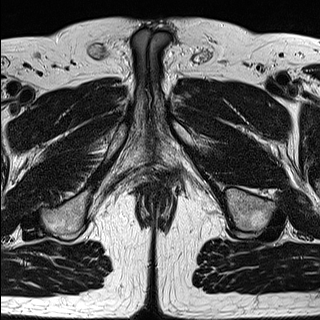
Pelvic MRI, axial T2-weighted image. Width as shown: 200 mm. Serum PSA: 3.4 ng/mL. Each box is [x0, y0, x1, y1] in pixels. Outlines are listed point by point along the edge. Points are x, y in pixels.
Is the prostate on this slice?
The prostate is not on this slice. The slice is inferior to the prostate apex.